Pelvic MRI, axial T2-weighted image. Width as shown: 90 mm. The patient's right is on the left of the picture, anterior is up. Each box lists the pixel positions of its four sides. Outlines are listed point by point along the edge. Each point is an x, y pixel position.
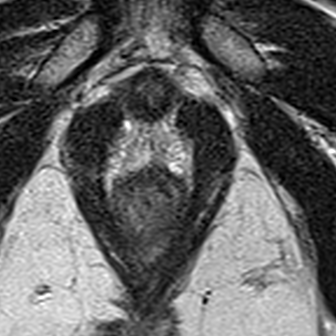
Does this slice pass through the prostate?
No. The slice is inferior to the prostate apex.